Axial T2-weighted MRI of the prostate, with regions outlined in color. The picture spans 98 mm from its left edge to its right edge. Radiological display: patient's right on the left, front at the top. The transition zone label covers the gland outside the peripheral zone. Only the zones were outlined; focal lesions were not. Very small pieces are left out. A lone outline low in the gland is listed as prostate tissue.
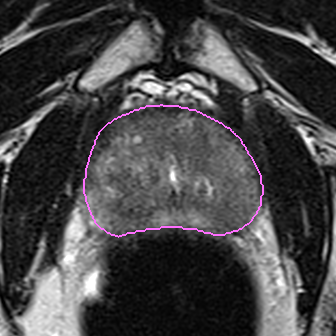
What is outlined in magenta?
Prostate tissue.
This slice is at the apex.